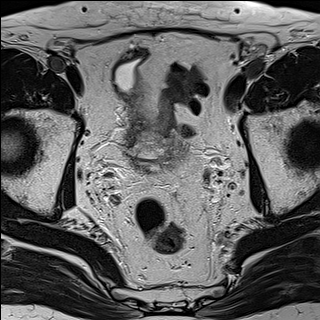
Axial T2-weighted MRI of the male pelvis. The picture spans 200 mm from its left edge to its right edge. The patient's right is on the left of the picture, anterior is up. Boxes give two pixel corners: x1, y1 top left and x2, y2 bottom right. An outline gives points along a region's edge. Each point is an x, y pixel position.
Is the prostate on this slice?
The prostate is not on this slice. The slice is superior to the prostate base.